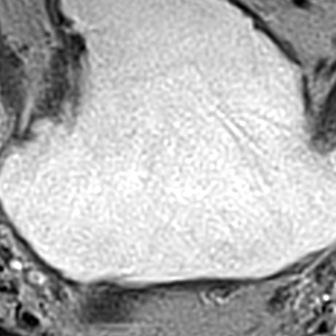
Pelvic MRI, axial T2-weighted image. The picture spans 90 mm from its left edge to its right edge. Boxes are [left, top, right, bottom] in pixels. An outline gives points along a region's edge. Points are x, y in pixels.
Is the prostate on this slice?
No. The slice is superior to the prostate base.